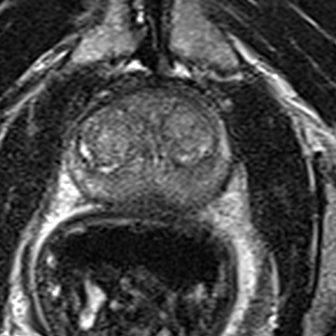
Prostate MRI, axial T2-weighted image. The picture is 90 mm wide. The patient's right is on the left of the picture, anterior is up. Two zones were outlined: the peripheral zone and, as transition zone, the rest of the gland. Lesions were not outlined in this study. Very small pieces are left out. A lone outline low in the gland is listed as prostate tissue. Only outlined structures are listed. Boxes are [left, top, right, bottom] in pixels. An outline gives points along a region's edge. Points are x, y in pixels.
Findings: The slice passes through the prostate at the mid-gland. Position of the peripheral zone: outline 222,129 229,138 229,167 213,195 195,205 160,198 99,200 85,193 68,169 73,138 80,157 100,172 125,172 149,158 197,168 213,158. Position of the transition zone (TZ): box [75, 91, 222, 172]. On this slice the prostate is 43 mm wide and 31 mm front to back.